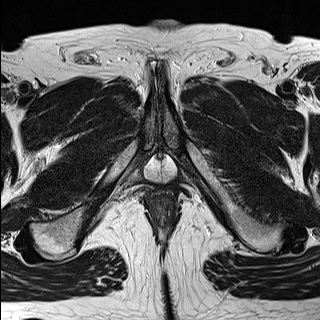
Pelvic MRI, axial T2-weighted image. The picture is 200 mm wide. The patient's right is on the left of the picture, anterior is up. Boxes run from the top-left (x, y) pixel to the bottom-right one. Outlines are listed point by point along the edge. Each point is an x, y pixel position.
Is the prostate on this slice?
No. The slice is inferior to the prostate apex.